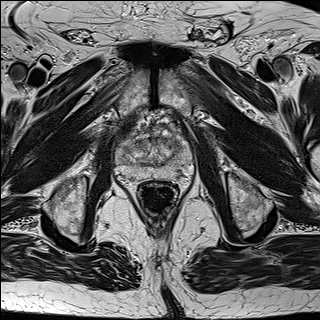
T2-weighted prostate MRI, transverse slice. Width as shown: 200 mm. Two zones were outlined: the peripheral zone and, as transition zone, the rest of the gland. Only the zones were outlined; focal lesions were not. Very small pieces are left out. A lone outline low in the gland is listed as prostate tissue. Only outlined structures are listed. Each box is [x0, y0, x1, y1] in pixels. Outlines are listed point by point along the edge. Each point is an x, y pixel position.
Peripheral zone (PZ): outline 152,127 182,135 194,156 192,167 186,174 167,182 124,178 115,166 118,144 127,136, leaving out outline 149,136 171,137 178,142 181,150 159,168 127,162 127,148. Position of the transition zone: box [126, 137, 180, 167].